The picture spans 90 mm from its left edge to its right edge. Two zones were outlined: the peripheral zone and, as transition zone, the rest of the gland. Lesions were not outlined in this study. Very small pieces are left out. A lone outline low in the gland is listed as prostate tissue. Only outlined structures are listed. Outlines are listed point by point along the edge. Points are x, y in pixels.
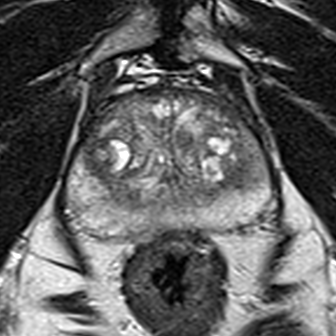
- Prostate MRI, axial T2-weighted image.
- Peripheral zone (PZ): outline 242,126 250,130 265,160 267,193 253,218 235,231 191,233 165,228 142,238 112,238 78,221 69,207 66,184 89,138 92,168 109,188 127,196 171,203 208,196 236,181 246,164.
- Transition zone (TZ): outline 162,87 211,94 235,111 247,138 235,185 167,204 118,194 96,177 89,138 103,111 127,94.